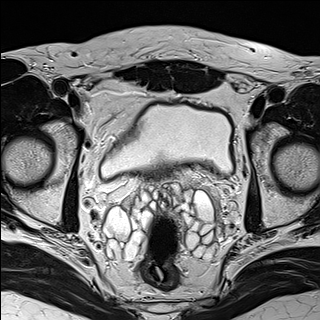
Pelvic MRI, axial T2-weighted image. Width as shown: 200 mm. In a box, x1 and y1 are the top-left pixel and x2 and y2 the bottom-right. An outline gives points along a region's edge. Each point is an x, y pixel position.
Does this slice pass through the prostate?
No. The slice lies above the base of the gland.